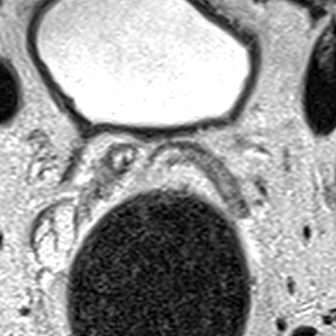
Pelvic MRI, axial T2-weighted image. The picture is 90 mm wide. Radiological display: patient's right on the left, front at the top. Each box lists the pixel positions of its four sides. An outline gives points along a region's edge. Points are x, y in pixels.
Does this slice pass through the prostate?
This slice does not pass through the prostate. The slice lies above the base of the gland.